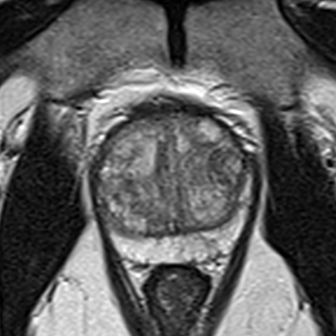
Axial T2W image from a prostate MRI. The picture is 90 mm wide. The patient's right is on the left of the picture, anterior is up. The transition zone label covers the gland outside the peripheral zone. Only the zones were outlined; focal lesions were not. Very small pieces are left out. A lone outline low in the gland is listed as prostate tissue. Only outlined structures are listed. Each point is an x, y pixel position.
Findings: The peripheral zone (PZ) is at (200, 243). The transition zone (TZ) is at (175, 170). The peripheral zone has higher T2 signal than the transition zone.